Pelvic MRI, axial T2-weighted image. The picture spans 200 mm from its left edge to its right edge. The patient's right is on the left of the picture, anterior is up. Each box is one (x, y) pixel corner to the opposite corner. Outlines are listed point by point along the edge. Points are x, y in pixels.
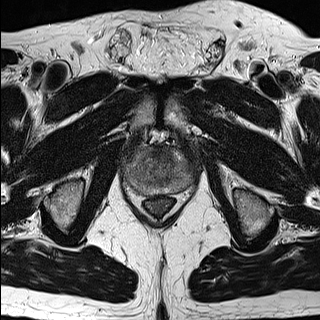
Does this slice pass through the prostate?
Yes.
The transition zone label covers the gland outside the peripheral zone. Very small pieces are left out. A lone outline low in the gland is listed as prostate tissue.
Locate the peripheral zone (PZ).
(182, 178).
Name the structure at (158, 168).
The transition zone.